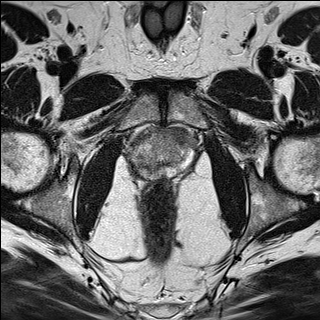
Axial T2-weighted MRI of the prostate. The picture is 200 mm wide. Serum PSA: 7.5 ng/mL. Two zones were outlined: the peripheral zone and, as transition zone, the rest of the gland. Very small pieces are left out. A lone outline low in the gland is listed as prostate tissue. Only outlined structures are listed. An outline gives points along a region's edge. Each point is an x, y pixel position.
Level: apex. Peripheral zone (PZ): outline (137, 142) (137, 150) (140, 156) (145, 161) (155, 166) (162, 167) (172, 165) (182, 160) (187, 155) (191, 145) (193, 153) (192, 161) (186, 169) (175, 176) (157, 179) (146, 178) (137, 173) (131, 165) (131, 150). Position of the transition zone (TZ): outline (160, 129) (175, 131) (191, 143) (183, 161) (159, 168) (139, 157) (136, 141). The transition zone makes up about 65% of the gland's cross-section.